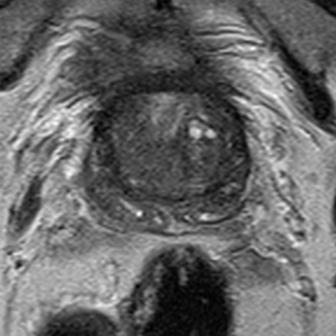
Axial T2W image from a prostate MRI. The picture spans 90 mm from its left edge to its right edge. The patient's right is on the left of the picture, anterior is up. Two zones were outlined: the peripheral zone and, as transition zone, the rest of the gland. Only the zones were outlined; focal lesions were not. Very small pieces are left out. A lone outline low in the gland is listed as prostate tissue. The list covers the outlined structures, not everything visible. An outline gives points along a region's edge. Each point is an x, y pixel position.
- The peripheral zone is at outline 97,140 122,185 148,197 177,201 208,197 222,189 248,152 253,167 250,197 233,218 193,232 161,232 109,220 97,206 90,187 90,157.
- The transition zone (TZ) is at outline 183,84 211,88 241,115 248,154 209,199 132,194 112,176 97,130 124,90.
- The transition zone makes up about 70% of the gland's cross-section.